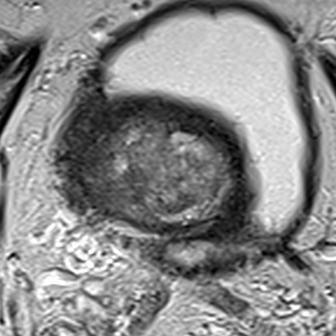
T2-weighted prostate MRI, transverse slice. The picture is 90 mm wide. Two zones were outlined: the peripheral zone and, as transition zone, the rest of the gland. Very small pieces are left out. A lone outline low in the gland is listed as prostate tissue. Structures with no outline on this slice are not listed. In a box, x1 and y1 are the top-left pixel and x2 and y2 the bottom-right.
{"level": "base", "transition zone (TZ)": "box x1=91 y1=111 x2=234 y2=235"}